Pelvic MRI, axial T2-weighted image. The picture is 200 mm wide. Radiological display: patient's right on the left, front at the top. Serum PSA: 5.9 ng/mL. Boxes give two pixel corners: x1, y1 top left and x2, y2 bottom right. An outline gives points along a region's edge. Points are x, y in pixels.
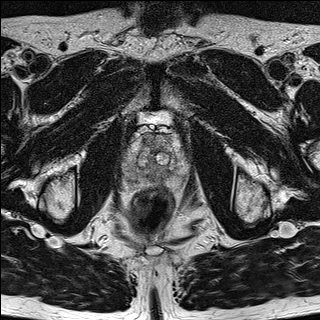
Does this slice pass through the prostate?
Yes.
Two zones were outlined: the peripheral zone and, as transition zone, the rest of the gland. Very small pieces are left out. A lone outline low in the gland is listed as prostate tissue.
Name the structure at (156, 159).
The transition zone.
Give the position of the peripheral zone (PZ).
Outline 167,133 177,136 185,149 188,168 183,182 175,187 156,185 141,190 122,187 120,173 123,157 128,146 140,135 143,141 136,157 139,172 148,178 164,179 173,171 176,166 176,157.